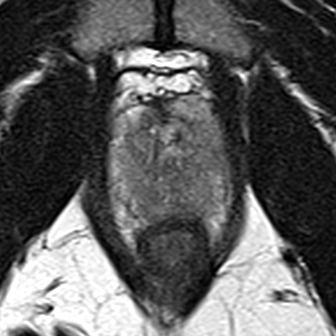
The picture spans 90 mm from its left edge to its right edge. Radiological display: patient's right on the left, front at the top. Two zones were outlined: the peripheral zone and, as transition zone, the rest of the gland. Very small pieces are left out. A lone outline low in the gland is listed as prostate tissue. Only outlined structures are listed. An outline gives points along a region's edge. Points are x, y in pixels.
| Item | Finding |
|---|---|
| Study | Axial T2W image from a prostate MRI |
| Peripheral zone (PZ) | outline 184,95 203,97 216,107 230,172 228,213 211,225 168,219 137,226 125,220 111,192 111,129 126,109 153,105 153,120 135,133 132,151 154,176 180,174 195,161 200,141 161,103 |
| Transition zone | outline 155,103 191,126 200,140 195,162 174,177 149,174 132,152 135,132 153,119 |
| Gland size | 33 x 35 mm (transverse x anteroposterior) |
| Transition zone share | about 25% of the gland's area |